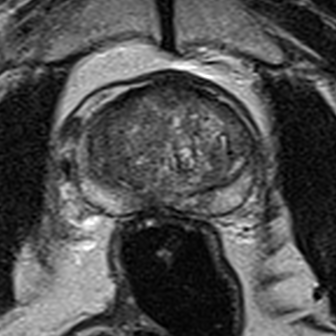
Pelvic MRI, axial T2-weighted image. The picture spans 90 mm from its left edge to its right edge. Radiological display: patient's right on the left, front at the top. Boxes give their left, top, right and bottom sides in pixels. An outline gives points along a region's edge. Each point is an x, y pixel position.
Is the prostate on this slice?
Yes.
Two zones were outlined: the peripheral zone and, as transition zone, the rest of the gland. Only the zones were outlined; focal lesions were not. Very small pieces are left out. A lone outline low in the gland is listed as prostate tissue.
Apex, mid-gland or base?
Mid-gland.
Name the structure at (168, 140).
The transition zone (TZ).
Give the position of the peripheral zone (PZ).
Outline (103, 109) (103, 117) (90, 142) (90, 158) (94, 167) (107, 180) (134, 190) (174, 197) (190, 197) (215, 190) (232, 178) (241, 167) (251, 140) (258, 155) (258, 173) (243, 206) (212, 218) (172, 208) (159, 208) (120, 218) (98, 211) (87, 201) (78, 184) (78, 146) (83, 132).